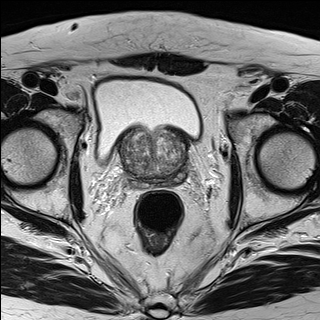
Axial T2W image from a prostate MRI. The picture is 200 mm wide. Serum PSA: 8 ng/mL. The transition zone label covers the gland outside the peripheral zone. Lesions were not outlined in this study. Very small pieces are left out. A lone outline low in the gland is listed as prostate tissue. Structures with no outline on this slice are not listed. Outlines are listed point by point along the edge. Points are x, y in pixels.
{"peripheral zone (PZ)": "outline (187, 163) (188, 173) (186, 177) (184, 180) (176, 184) (157, 185) (132, 177) (130, 174) (145, 179) (157, 179) (167, 176)", "transition zone (TZ)": "outline (138, 126) (151, 134) (165, 128) (173, 130) (186, 143) (188, 163) (158, 179) (129, 174) (123, 167) (120, 148) (123, 135)", "gland size": "43 x 36 mm (transverse x anteroposterior)"}